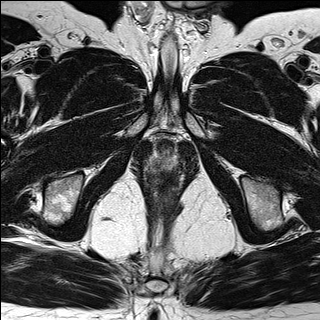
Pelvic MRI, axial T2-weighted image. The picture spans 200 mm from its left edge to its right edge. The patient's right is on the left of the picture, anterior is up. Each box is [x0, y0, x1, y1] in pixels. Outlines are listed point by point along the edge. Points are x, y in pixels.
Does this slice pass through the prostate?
The prostate is not on this slice. The slice is inferior to the prostate apex.